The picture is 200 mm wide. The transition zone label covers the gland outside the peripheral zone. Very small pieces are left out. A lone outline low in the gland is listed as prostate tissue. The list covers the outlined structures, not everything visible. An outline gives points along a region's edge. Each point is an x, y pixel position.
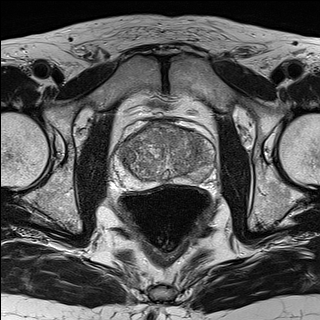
Findings: Axial T2-weighted MRI of the prostate. Level: mid-gland. Position of the peripheral zone: outline 193,130 203,134 215,147 215,163 213,170 204,180 198,183 171,183 149,187 146,189 132,189 122,186 120,178 113,166 113,157 117,147 132,133 136,135 129,142 125,150 124,164 126,168 142,180 165,181 188,173 201,161 204,153 203,146 198,139 189,132. The transition zone (TZ) is at outline 156,122 183,128 203,143 204,158 189,174 153,182 141,181 125,169 123,156 129,141. The transition zone makes up about 70% of the gland's cross-section.